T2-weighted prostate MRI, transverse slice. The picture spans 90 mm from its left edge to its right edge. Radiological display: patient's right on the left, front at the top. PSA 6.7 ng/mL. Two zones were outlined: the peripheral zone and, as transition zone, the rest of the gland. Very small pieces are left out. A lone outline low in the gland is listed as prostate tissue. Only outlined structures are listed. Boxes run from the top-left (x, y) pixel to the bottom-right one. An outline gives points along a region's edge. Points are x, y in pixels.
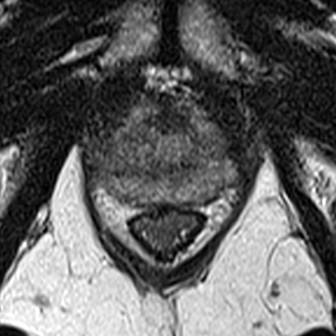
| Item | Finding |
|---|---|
| Peripheral zone | outline 150,102 150,113 136,125 127,141 127,154 134,171 152,182 171,182 197,168 201,145 186,106 194,105 213,121 234,161 234,174 224,189 206,200 180,205 137,203 121,198 104,184 96,167 99,142 129,112 |
| Transition zone | box (127, 100) to (201, 182) |
| Transition zone share | about 40% of the gland's area |